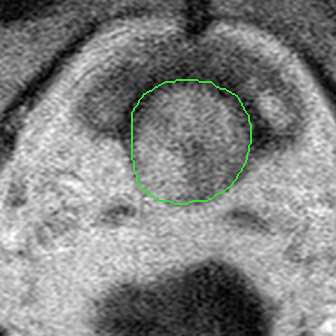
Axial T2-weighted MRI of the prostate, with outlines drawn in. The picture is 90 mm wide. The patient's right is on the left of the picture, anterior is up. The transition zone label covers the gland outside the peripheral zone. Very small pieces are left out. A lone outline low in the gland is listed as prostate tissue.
Green: the transition zone.
This slice is at the base.